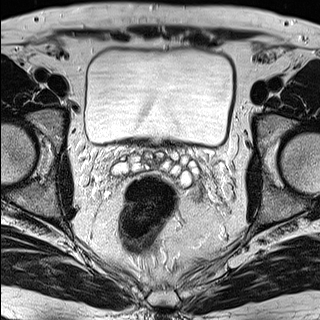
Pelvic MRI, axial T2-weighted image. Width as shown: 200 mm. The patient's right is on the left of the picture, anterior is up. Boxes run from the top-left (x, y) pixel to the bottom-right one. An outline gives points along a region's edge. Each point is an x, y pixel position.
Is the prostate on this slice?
No. The slice is superior to the prostate base.